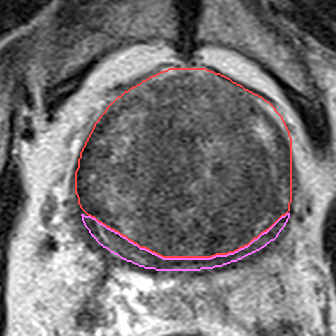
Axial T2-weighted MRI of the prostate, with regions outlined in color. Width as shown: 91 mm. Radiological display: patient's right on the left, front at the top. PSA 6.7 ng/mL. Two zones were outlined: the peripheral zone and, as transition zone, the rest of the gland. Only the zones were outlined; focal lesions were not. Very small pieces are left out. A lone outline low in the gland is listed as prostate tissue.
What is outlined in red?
The transition zone (TZ).
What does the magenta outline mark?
The peripheral zone (PZ).
On this slice the prostate is 59 mm wide and 55 mm front to back. The transition zone makes up about 90% of the gland's cross-section.